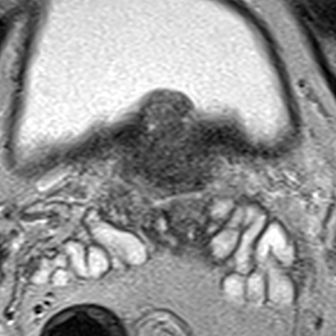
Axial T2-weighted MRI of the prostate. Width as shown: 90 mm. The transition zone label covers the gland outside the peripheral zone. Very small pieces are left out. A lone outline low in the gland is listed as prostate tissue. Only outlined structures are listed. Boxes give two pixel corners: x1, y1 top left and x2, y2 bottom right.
- Level: base.
- Transition zone (TZ): box x1=132 y1=94 x2=204 y2=190.